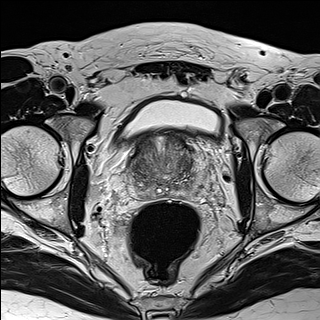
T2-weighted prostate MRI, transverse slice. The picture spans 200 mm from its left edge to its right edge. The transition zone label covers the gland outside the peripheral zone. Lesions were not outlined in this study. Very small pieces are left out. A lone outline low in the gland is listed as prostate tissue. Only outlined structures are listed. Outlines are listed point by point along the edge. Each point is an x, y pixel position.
- The slice passes through the prostate at the base.
- Position of the peripheral zone (PZ): outline 193,146 207,163 214,177 213,186 205,201 195,202 178,198 159,198 146,201 135,198 128,191 126,186 126,170 128,166 132,170 132,177 135,184 142,190 148,191 158,188 173,189 186,185 191,181 194,174.
- Position of the transition zone: outline 160,133 193,145 194,175 183,187 141,191 135,185 127,164 149,137.
- The peripheral zone is hyperintense to the transition zone.